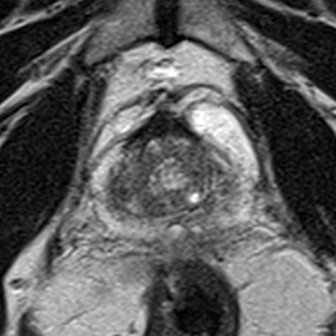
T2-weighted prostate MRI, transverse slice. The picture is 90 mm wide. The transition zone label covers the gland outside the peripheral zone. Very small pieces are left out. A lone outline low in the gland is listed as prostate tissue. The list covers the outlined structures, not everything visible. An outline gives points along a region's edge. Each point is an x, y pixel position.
Findings: Level: mid-gland. Peripheral zone (PZ): outline 203,101 220,106 237,123 253,155 258,183 248,210 221,225 192,227 152,241 128,241 118,236 99,210 94,176 104,157 124,143 127,146 108,177 111,195 123,210 139,218 178,218 202,213 222,196 227,172 200,141 188,117 193,106. Transition zone (TZ): outline 155,126 189,128 219,155 229,185 216,207 138,220 114,204 113,161 129,137. On this slice the prostate is 44 mm wide and 38 mm front to back. The peripheral zone is hyperintense to the transition zone.